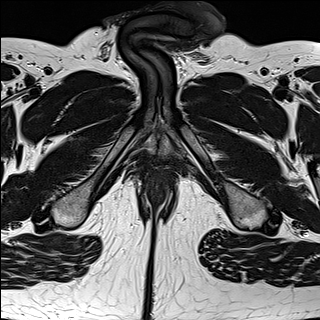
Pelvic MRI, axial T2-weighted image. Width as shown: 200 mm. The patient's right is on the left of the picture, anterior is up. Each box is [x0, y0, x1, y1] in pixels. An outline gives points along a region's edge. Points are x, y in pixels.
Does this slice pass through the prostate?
This slice does not pass through the prostate. The slice lies below the apex of the gland.